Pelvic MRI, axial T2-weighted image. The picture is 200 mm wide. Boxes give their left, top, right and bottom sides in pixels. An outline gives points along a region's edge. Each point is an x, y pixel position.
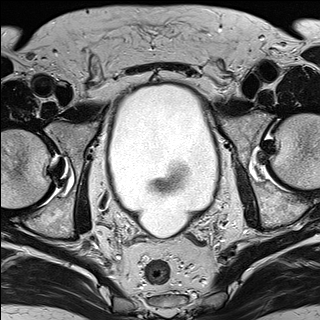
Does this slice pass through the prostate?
The prostate is not on this slice. The slice is superior to the prostate base.